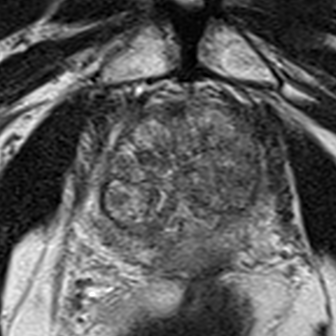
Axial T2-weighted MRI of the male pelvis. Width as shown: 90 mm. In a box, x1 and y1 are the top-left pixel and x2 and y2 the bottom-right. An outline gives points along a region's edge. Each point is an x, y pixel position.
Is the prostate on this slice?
Yes.
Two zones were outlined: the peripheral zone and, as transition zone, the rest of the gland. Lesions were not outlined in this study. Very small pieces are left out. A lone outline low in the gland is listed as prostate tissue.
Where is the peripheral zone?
Outline 262,172 271,193 268,221 242,252 220,262 185,269 140,266 120,255 98,231 96,206 101,195 117,223 141,238 178,238 213,229 231,220 252,199.
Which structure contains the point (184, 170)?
The transition zone.